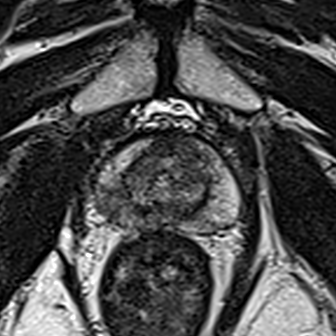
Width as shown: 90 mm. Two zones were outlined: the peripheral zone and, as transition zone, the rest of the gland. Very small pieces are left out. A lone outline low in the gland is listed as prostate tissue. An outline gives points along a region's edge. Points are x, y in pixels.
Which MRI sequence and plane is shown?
T2-weighted prostate MRI, transverse slice.
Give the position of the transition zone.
Outline 169,133 193,141 208,190 191,214 145,214 127,195 125,174.
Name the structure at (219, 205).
The peripheral zone.